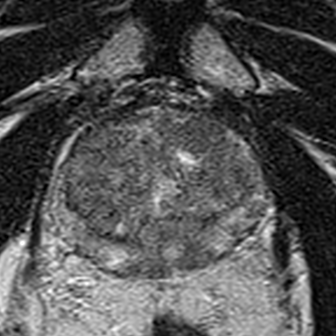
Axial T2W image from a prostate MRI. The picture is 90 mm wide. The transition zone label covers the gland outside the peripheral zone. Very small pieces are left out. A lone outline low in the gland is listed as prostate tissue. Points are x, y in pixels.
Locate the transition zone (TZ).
(144, 172).
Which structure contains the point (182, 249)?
The peripheral zone.